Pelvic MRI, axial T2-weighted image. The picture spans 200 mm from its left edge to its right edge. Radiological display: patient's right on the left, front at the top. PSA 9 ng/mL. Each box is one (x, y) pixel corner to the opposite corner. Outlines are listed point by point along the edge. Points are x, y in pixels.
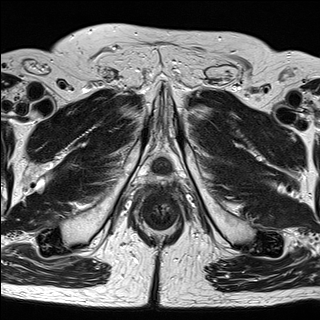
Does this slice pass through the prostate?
The prostate is not on this slice. The slice lies below the apex of the gland.